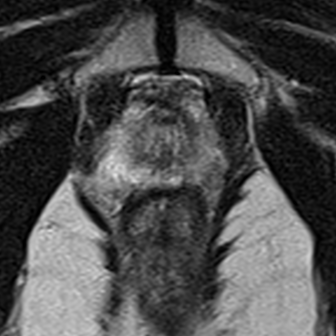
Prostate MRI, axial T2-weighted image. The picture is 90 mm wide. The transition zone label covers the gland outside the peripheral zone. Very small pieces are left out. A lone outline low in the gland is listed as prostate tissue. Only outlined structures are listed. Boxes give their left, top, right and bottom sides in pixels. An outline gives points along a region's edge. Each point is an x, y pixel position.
The slice passes through the prostate at the apex. Position of the peripheral zone (PZ): outline (147, 97) (155, 109) (134, 133) (134, 146) (144, 161) (170, 166) (187, 161) (196, 152) (197, 129) (185, 103) (188, 99) (206, 108) (215, 120) (227, 153) (225, 175) (181, 190) (114, 190) (99, 159) (101, 144) (123, 110) (132, 101). The transition zone is at box left=134, top=96, right=197, bottom=166. The gland measures 34 mm transverse by 26 mm anteroposterior on this slice. The peripheral zone is hyperintense to the transition zone.